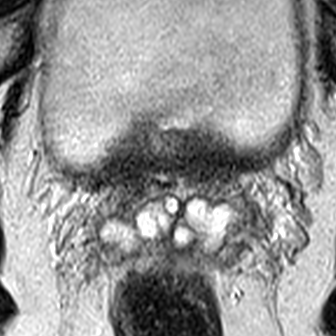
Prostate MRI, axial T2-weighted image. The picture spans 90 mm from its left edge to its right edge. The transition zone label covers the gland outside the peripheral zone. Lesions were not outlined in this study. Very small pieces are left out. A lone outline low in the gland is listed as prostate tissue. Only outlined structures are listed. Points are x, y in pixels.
- Level: base.
- Position of the transition zone (TZ): (172, 153).